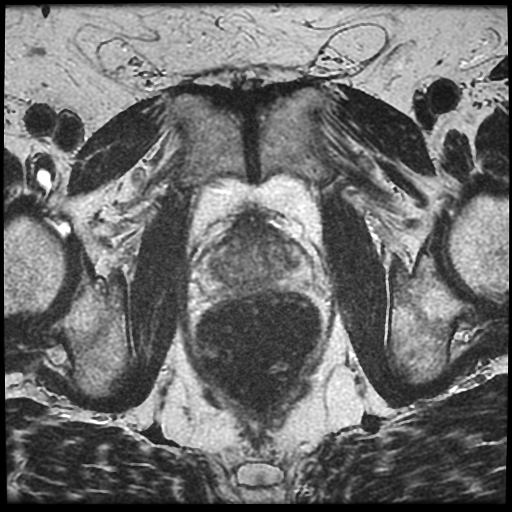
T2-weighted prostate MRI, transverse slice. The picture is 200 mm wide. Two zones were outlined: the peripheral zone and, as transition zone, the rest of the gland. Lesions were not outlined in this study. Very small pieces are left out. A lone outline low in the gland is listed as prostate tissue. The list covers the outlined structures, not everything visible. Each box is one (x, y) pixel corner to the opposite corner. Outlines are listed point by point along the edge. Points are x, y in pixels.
{"peripheral zone": "outline 274,228 281,230 304,249 311,259 312,278 306,287 291,292 234,298 209,297 201,291 197,280 199,257 215,240 220,244 213,261 213,270 218,276 232,283 261,284 289,270 296,259", "transition zone": "box (213, 224) to (296, 285)"}